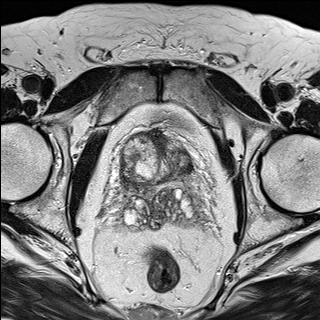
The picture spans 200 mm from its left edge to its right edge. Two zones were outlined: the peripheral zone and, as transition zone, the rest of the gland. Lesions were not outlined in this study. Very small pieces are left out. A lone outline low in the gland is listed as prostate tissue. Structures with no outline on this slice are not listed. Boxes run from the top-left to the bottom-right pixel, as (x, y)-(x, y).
Axial T2-weighted MRI of the prostate. Level: base. Position of the transition zone (TZ): box (121, 132)-(187, 185).